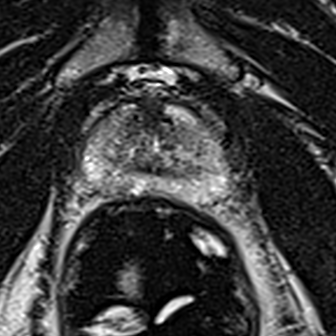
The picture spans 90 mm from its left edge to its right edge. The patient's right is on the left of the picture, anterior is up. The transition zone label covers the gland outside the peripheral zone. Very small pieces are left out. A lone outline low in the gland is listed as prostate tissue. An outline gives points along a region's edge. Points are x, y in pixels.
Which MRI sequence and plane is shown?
Axial T2-weighted MRI of the prostate.
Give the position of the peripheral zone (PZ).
Outline 126,104 131,105 131,111 106,138 106,157 112,165 129,172 151,174 175,181 190,179 198,174 204,166 201,145 194,134 164,108 166,104 177,104 200,118 222,147 227,171 220,188 206,198 181,198 156,191 115,191 98,185 90,177 82,159 85,137 106,114.
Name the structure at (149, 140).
The transition zone.